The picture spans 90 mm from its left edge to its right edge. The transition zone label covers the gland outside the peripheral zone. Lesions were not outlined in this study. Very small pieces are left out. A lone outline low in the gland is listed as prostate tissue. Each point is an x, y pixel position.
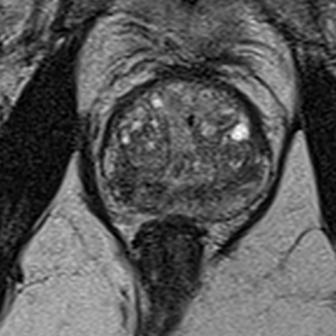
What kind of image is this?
Axial T2-weighted MRI of the prostate.
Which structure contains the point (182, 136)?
The transition zone.
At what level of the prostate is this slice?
Mid-gland.
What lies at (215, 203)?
The peripheral zone (PZ).